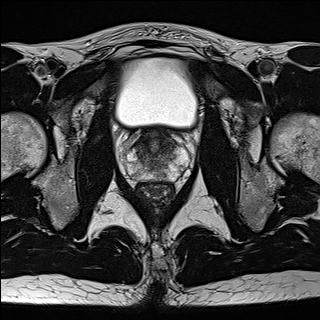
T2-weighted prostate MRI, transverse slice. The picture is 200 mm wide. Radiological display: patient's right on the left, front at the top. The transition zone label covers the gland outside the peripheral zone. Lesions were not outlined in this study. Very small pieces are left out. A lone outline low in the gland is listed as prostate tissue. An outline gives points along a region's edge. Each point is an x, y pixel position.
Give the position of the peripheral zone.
Outline 175,144 186,150 188,154 188,166 175,181 137,181 128,174 124,159 126,153 131,148 134,148 140,161 147,168 159,169 171,159.
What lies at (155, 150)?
The transition zone (TZ).